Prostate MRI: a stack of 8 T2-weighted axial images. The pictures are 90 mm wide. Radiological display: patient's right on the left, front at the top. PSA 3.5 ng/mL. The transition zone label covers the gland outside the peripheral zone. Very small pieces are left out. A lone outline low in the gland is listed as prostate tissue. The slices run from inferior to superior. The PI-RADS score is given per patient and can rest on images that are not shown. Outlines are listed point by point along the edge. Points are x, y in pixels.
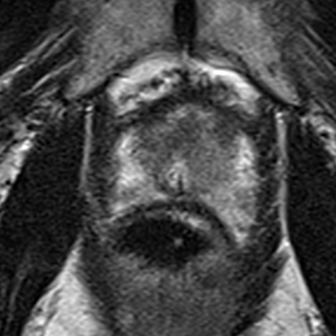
Picture 1, apex. Position of the transition zone: outline 184,107 218,112 234,131 236,159 216,188 176,196 143,164 141,141 155,120.
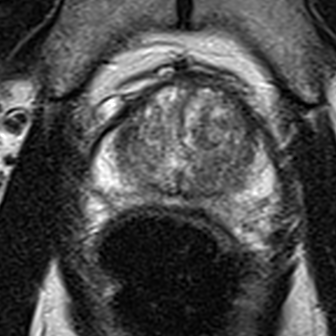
Picture 2, apex. Position of the transition zone: outline 173,83 218,91 251,121 251,164 224,191 197,199 156,191 119,157 137,109.
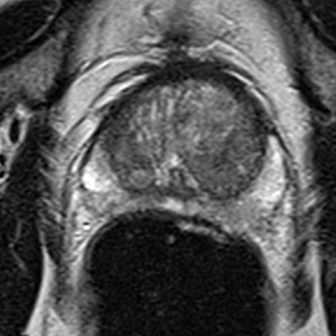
Picture 3, mid-gland. Position of the transition zone: outline 181,79 229,86 262,129 257,173 223,200 137,193 108,150 113,123 141,92.
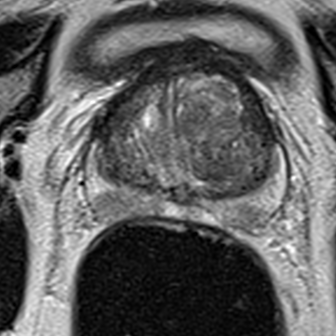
Picture 4, mid-gland. Transition zone: outline 208,68 242,75 262,106 271,157 256,186 213,200 119,179 103,147 120,106 161,77.
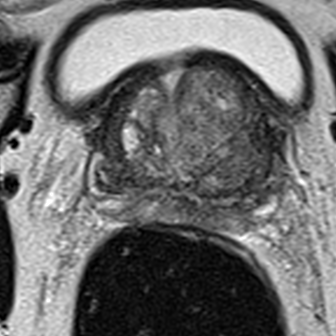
Picture 5. Transition zone: outline 184,68 223,70 254,94 269,146 254,184 225,193 173,182 137,189 111,175 103,143 118,98.
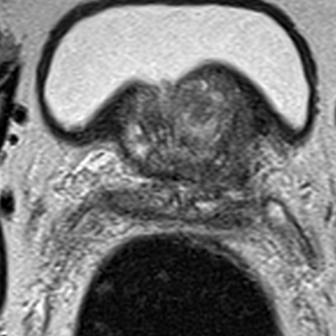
Picture 6. The transition zone is at outline 196,70 220,70 236,86 241,123 208,165 158,176 127,150 122,107 139,85 166,92.
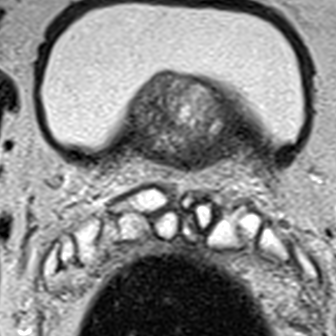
Picture 7, base. The transition zone is at outline 161,77 200,79 229,104 234,130 217,156 179,165 138,143 136,102.
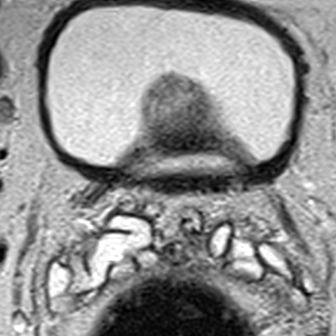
Picture 8, base. The transition zone is at outline 165,80 186,80 200,93 200,115 188,127 161,129 147,118 147,101.
Largest cross-section on picture 4: 53 x 43 mm (transverse x anteroposterior). The transition zone accounts for about 75% of the outlined gland volume. About 25% of the outlined gland is peripheral zone. PI-RADS category: 2, clinically significant cancer unlikely.